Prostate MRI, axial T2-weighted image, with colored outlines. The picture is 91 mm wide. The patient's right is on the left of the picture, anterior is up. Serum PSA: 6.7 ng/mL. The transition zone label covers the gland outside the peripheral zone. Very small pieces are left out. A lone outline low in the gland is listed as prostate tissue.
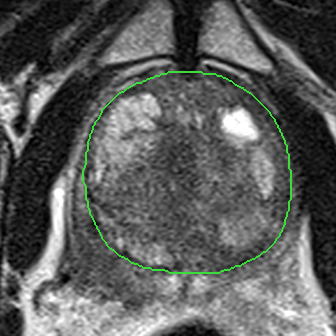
The green line outlines the transition zone.